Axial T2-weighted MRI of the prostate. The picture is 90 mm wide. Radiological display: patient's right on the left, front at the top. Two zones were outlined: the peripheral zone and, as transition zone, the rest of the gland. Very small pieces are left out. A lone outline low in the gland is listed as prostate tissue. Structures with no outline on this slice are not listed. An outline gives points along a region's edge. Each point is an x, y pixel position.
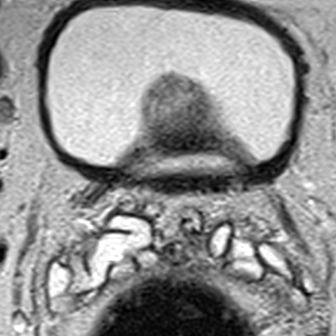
{"level": "base", "transition zone": "outline 165,80 186,80 200,93 200,115 188,127 161,129 147,118 147,101"}